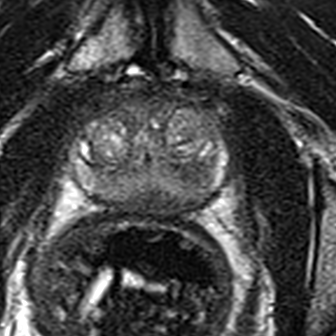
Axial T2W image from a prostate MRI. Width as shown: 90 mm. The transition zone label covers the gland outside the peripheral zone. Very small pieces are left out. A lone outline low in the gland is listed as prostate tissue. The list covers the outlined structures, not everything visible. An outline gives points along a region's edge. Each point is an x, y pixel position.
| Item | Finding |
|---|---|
| Peripheral zone | outline (76, 138) (84, 156) (104, 172) (125, 174) (153, 165) (183, 176) (204, 170) (215, 159) (221, 141) (227, 149) (227, 172) (210, 198) (184, 214) (127, 210) (91, 195) (82, 186) (70, 161) |
| Transition zone (TZ) | outline (132, 99) (182, 99) (208, 113) (222, 137) (216, 160) (185, 177) (152, 166) (126, 175) (94, 168) (76, 134) (102, 108) |
| Gland size | 42 x 31 mm (transverse x anteroposterior) |